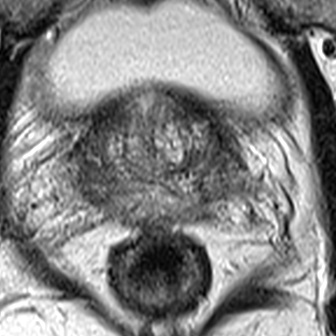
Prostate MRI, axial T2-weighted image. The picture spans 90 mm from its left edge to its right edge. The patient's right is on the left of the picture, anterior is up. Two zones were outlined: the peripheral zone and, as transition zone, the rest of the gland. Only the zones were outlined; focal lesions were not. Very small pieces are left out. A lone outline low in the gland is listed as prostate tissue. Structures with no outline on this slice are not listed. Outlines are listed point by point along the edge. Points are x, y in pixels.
- The slice passes through the prostate at the base.
- Position of the peripheral zone (PZ): outline (105, 123) (106, 152) (126, 172) (144, 177) (172, 174) (200, 160) (210, 150) (211, 131) (224, 130) (231, 144) (226, 191) (179, 221) (127, 221) (94, 200) (80, 181) (82, 143).
- Transition zone: outline (146, 107) (199, 115) (215, 133) (211, 152) (173, 176) (125, 174) (101, 148) (101, 130).
- The gland measures 41 mm transverse by 30 mm anteroposterior on this slice.